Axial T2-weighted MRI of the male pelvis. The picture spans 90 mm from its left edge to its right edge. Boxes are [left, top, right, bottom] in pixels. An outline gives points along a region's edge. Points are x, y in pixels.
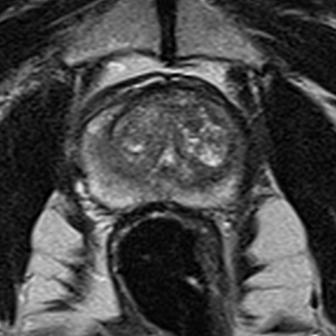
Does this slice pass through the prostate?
Yes.
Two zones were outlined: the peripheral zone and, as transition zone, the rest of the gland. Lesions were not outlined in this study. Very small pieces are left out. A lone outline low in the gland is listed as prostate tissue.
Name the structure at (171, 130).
The transition zone.
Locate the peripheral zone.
Outline 209,97 222,103 241,127 246,144 246,168 239,196 228,204 208,208 184,206 169,199 154,201 126,213 102,206 83,168 85,134 90,120 126,101 127,107 108,138 111,160 121,171 136,178 171,176 190,183 211,183 221,178 232,164 232,140 225,124 211,110.